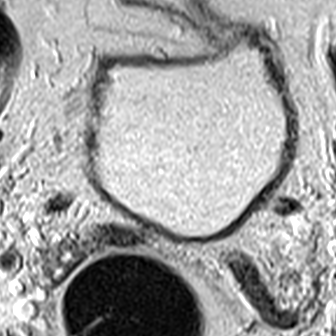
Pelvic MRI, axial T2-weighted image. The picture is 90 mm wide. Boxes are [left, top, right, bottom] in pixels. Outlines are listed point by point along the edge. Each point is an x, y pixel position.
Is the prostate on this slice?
This slice does not pass through the prostate. The slice is superior to the prostate base.